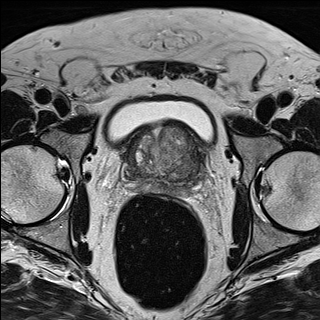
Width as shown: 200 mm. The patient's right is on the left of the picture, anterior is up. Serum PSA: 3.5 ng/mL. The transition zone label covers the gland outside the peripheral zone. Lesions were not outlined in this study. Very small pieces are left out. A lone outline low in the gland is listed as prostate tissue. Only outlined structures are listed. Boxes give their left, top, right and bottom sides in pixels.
- Prostate MRI, axial T2-weighted image.
- Position of the transition zone: box left=128, top=127, right=198, bottom=180.